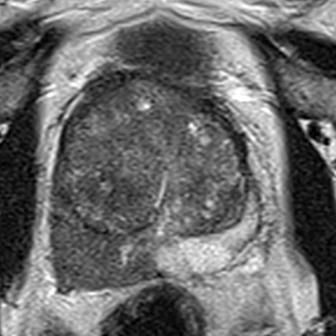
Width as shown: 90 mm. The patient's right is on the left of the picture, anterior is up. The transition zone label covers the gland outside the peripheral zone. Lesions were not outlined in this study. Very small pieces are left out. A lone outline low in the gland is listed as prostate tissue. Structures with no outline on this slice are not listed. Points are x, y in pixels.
- Axial T2W image from a prostate MRI.
- The slice passes through the prostate at the mid-gland.
- Position of the peripheral zone: (85, 255).
- Transition zone (TZ): (141, 159).
- On this slice the prostate is 55 mm wide and 57 mm front to back.